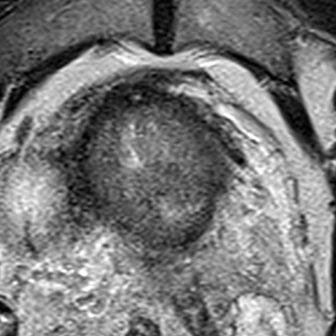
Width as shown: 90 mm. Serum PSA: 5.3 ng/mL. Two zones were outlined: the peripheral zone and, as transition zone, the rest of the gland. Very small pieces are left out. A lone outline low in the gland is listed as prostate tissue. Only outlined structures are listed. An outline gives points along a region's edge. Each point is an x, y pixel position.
- T2-weighted prostate MRI, transverse slice.
- The slice passes through the prostate at the base.
- The transition zone is at outline 140,92 194,110 224,152 216,202 184,240 123,223 87,168 95,125.